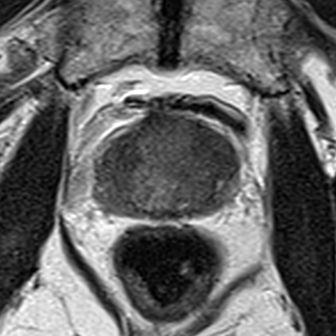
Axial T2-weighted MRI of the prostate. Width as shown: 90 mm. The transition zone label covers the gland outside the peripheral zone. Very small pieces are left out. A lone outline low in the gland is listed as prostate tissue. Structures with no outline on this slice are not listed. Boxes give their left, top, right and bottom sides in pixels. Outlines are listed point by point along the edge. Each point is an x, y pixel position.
- The slice passes through the prostate at the mid-gland.
- Position of the peripheral zone: outline (107, 150) (108, 165) (117, 190) (133, 204) (151, 213) (177, 213) (201, 201) (229, 178) (238, 159) (239, 183) (234, 196) (226, 204) (199, 218) (132, 218) (106, 206) (97, 194) (95, 167).
- The transition zone is at box left=108, top=115, right=236, bottom=213.
- The transition zone makes up about 80% of the gland's cross-section.